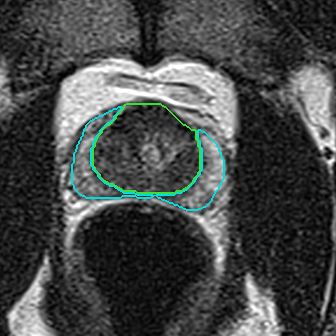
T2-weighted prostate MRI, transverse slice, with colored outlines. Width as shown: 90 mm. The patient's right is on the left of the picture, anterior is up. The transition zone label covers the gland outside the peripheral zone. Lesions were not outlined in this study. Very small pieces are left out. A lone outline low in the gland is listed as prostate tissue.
Outlines: Cyan: the peripheral zone. Outlined in green: the transition zone.
The peripheral zone is hyperintense to the transition zone.